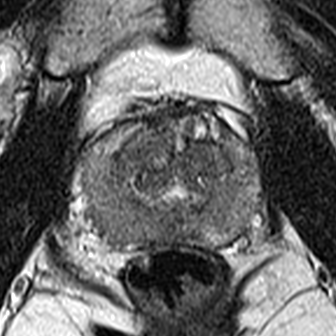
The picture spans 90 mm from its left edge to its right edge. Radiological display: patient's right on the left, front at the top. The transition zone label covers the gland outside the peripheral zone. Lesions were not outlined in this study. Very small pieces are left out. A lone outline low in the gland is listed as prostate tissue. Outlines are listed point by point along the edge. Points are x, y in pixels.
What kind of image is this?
T2-weighted prostate MRI, transverse slice.
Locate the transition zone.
Outline 174,100 207,106 226,128 234,175 200,207 145,205 118,178 120,149 142,112.
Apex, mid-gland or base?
Mid-gland.
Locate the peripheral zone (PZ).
Outline 133,111 140,112 140,119 117,163 119,177 133,197 153,206 199,206 206,202 233,174 226,149 230,126 247,141 261,167 261,196 252,222 228,239 200,246 124,246 100,234 84,203 82,164 95,137.